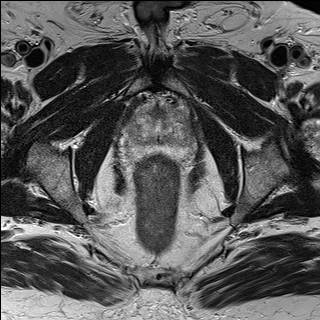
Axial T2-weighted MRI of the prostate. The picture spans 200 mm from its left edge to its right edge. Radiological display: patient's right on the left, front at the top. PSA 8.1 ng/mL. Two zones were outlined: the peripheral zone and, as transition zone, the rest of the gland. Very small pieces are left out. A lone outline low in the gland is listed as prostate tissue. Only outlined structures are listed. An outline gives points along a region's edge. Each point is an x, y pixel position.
Level: apex. Peripheral zone: outline (125, 134) (129, 140) (135, 145) (148, 148) (179, 146) (183, 144) (189, 138) (189, 151) (187, 155) (181, 159) (171, 159) (156, 154) (145, 155) (134, 158) (130, 156) (125, 149). Transition zone: outline (155, 104) (175, 105) (184, 112) (191, 129) (184, 144) (147, 148) (129, 141) (125, 135) (129, 118) (138, 109). On this slice the prostate is 41 mm wide and 34 mm front to back. The peripheral zone is hyperintense to the transition zone.